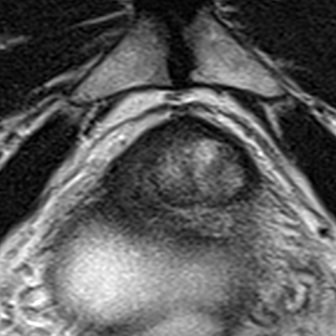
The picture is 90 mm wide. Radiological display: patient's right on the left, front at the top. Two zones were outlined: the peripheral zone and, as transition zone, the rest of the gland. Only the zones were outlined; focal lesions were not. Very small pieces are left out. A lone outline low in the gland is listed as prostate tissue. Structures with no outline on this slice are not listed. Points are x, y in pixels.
Axial T2-weighted MRI of the prostate. This slice is at the base. Position of the peripheral zone: (217, 220). Transition zone (TZ): (182, 162).